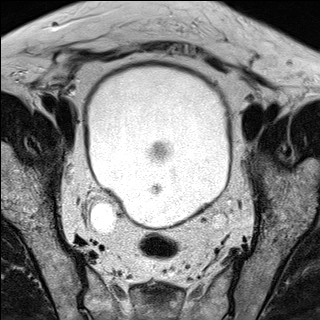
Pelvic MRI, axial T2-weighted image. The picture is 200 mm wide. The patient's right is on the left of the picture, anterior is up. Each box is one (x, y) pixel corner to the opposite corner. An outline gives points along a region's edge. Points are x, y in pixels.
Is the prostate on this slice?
No. The slice is superior to the prostate base.